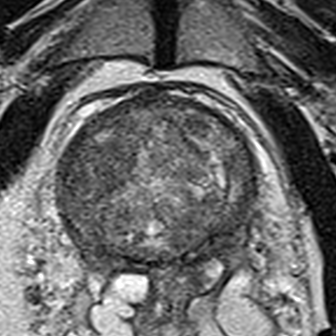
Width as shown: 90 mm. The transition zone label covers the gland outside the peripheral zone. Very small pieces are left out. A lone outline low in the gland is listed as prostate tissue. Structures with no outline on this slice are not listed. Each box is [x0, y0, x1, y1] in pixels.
- Axial T2W image from a prostate MRI.
- Position of the transition zone (TZ): box [62, 95, 251, 263].